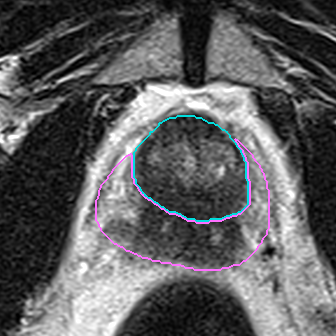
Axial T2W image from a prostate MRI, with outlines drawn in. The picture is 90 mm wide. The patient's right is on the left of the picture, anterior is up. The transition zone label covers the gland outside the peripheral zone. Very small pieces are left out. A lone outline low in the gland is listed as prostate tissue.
Outlines: Magenta: the peripheral zone. Outlined in cyan: the transition zone.
The gland measures 47 mm transverse by 42 mm anteroposterior on this slice. About 45% of the gland's area here is transition zone. The peripheral zone is hyperintense to the transition zone.